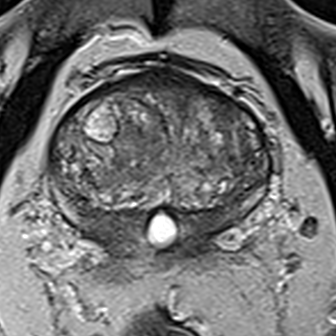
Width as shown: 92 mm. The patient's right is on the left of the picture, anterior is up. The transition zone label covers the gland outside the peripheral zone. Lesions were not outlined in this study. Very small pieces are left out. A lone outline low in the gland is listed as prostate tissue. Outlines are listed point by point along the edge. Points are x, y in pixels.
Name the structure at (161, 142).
The transition zone (TZ).
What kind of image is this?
Axial T2-weighted MRI of the prostate.
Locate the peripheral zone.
Outline 54,173 77,198 126,212 146,207 209,210 241,198 255,189 266,175 270,178 261,200 251,212 226,230 210,235 199,246 182,246 176,222 163,209 158,209 149,218 147,242 140,252 120,255 103,248 64,217 55,202 51,178.
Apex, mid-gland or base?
Mid-gland.